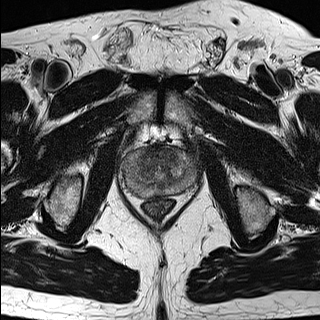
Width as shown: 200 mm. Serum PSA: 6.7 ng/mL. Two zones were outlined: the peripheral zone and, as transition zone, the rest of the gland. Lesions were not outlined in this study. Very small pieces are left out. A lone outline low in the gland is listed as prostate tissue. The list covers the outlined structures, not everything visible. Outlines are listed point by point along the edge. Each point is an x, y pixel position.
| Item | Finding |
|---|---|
| Study | T2-weighted prostate MRI, transverse slice |
| Level | mid-gland |
| Peripheral zone | outline 143,148 148,148 137,160 134,168 138,179 143,184 151,187 162,188 174,184 181,179 183,175 183,167 171,148 188,154 194,161 196,178 192,185 183,192 174,195 161,195 149,198 141,198 134,195 128,188 124,178 124,162 130,154 |
| Transition zone (TZ) | outline 150,146 169,146 174,151 184,166 179,182 155,189 138,180 134,163 |
| Peripheral zone signal | hyperintense to the transition zone |